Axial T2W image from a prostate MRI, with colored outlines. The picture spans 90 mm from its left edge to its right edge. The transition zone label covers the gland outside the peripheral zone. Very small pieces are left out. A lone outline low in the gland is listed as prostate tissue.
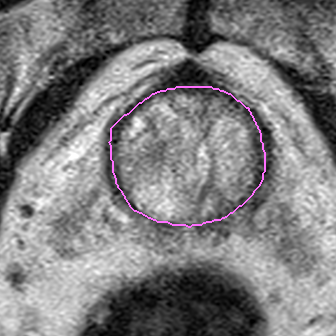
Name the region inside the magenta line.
The transition zone (TZ).